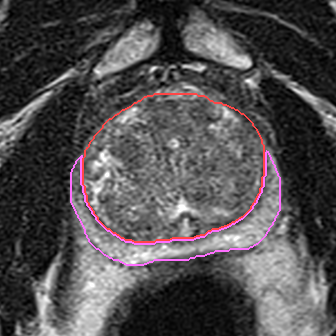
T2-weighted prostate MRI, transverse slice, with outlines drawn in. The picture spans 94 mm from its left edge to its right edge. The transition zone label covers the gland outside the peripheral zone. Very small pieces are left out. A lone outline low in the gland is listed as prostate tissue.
Outlines: Magenta: the peripheral zone (PZ). Red: the transition zone.
On this slice the prostate is 59 mm wide and 48 mm front to back. The peripheral zone has higher T2 signal than the transition zone.